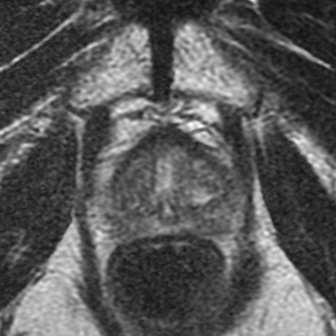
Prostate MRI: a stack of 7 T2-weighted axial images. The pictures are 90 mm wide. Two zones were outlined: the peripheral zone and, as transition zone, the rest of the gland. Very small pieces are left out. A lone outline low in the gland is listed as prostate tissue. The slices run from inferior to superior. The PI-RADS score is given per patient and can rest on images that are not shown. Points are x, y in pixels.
Picture 1, apex. Transition zone (TZ): (166, 169).
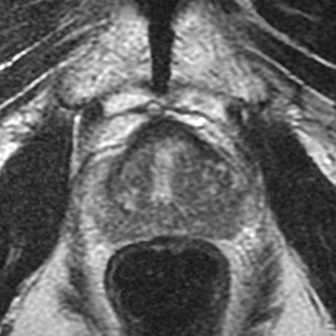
Picture 2, apex. Transition zone (TZ): (166, 168).
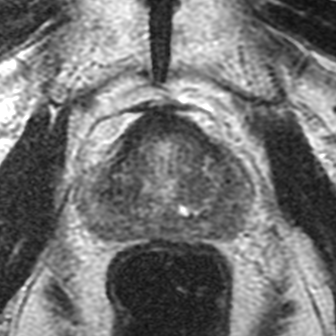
Picture 3, mid-gland. Transition zone (TZ): (163, 164).
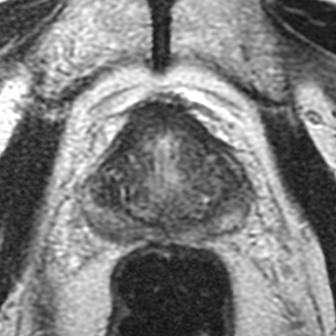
Picture 4, mid-gland. Position of the transition zone (TZ): (165, 165).
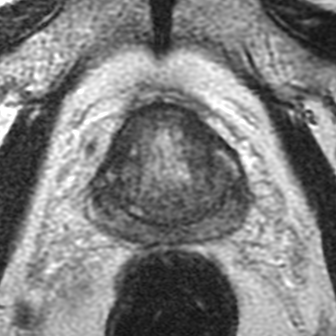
Picture 5, mid-gland. The transition zone (TZ) is at (162, 167).
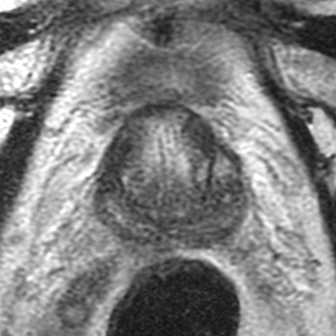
Picture 6, base. The transition zone (TZ) is at (160, 166).
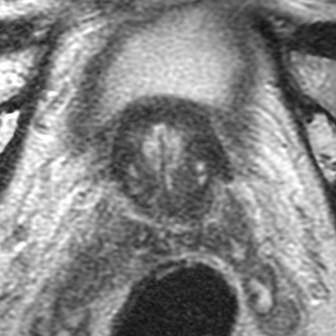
Picture 7, base. Transition zone (TZ): (165, 172).
At its widest the gland measures about 43 mm transverse by 37 mm anteroposterior. About 70% of the outlined gland is transition zone. PI-RADS category: 2, clinically significant cancer unlikely.